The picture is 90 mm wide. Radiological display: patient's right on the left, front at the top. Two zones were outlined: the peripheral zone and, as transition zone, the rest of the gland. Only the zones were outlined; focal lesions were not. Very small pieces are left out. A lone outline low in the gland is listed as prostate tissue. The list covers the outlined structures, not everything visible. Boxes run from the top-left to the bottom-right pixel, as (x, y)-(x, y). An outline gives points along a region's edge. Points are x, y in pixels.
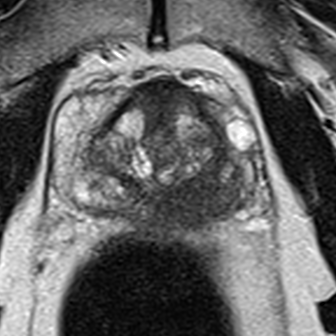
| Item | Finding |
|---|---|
| Study | Axial T2W image from a prostate MRI |
| Peripheral zone | outline (101, 89) (135, 90) (103, 123) (93, 144) (96, 162) (114, 180) (139, 196) (159, 199) (179, 199) (203, 185) (222, 161) (222, 141) (203, 109) (204, 99) (234, 111) (254, 131) (257, 183) (252, 196) (227, 220) (187, 227) (91, 217) (69, 206) (54, 187) (54, 124) (70, 99) |
| Transition zone | box (93, 82)-(222, 199) |
| Transition zone share | about 45% of the gland's area |
| Peripheral zone signal | hyperintense to the transition zone |